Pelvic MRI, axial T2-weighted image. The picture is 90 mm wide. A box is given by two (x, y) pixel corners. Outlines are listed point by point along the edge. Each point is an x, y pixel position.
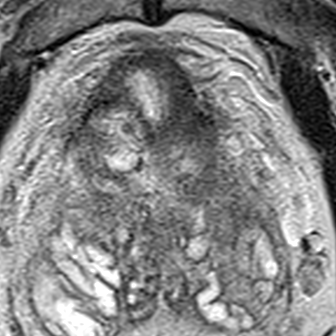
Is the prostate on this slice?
Yes.
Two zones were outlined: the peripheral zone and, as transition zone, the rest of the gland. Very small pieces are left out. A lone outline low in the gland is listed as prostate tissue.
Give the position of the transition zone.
Box (87, 104)-(208, 169).
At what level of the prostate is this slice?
Base.